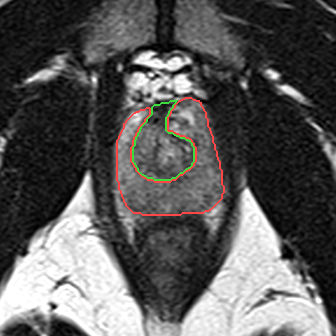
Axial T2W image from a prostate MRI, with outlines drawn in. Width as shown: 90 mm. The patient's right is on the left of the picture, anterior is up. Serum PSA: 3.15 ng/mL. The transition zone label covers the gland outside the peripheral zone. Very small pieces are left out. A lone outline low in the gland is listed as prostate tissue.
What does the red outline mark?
The peripheral zone.
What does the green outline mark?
The transition zone (TZ).
This slice is at the apex. The gland measures 29 mm transverse by 32 mm anteroposterior on this slice. The transition zone makes up about 30% of the gland's cross-section.